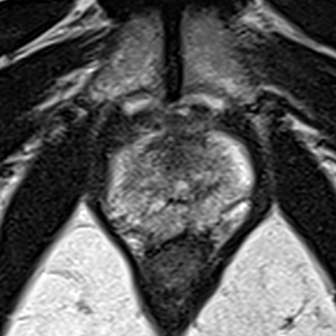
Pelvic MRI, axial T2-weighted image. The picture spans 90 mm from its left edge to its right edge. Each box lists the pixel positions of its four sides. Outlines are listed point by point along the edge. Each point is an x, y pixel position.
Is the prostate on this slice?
Yes.
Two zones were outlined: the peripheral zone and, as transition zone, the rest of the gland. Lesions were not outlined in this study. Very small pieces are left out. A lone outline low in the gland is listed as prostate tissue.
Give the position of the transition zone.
(175, 164).
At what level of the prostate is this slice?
Apex.
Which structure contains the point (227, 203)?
The peripheral zone (PZ).